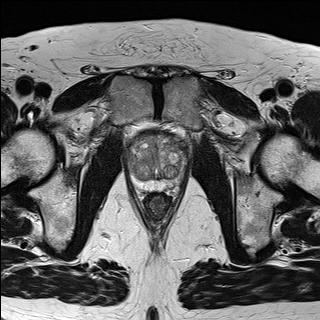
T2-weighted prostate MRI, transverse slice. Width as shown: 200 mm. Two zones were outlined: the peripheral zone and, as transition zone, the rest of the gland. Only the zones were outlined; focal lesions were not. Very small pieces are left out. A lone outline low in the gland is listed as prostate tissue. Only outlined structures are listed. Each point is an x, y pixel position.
Position of the peripheral zone: (152, 184). The transition zone is at (151, 155). The gland measures 38 mm transverse by 38 mm anteroposterior on this slice. The transition zone makes up about 80% of the gland's cross-section. The peripheral zone has higher T2 signal than the transition zone.